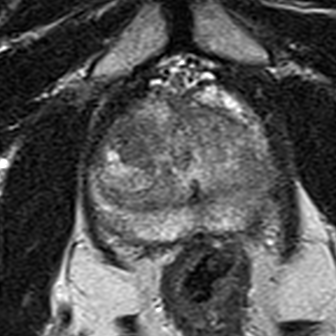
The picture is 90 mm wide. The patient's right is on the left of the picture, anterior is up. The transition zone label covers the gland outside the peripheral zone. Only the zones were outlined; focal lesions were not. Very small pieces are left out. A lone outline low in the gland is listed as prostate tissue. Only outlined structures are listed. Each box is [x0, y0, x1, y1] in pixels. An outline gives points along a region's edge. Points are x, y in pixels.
Axial T2-weighted MRI of the prostate. Peripheral zone: outline 198,93 228,93 263,123 271,149 271,182 261,212 239,231 181,240 165,247 145,247 120,238 93,210 89,191 92,164 103,192 114,203 133,210 154,210 194,198 227,198 252,182 259,159 252,132 205,104. Position of the transition zone: box [92, 93, 259, 210]. The gland measures 49 mm transverse by 41 mm anteroposterior on this slice.